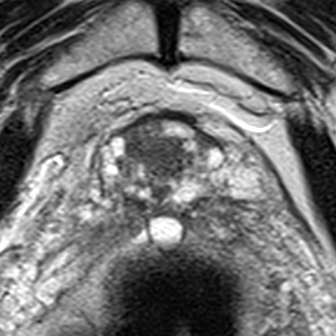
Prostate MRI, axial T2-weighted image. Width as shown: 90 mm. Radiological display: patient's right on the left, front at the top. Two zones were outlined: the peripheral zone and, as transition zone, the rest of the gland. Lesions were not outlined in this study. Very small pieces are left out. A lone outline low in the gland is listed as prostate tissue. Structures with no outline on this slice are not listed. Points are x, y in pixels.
Findings: The slice passes through the prostate at the base. Position of the transition zone (TZ): (163, 168).